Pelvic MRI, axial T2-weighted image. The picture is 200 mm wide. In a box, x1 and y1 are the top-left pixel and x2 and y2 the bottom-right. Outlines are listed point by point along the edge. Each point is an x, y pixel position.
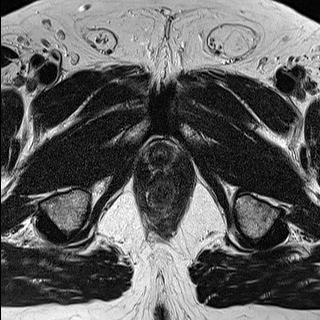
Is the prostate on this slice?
No. The slice is inferior to the prostate apex.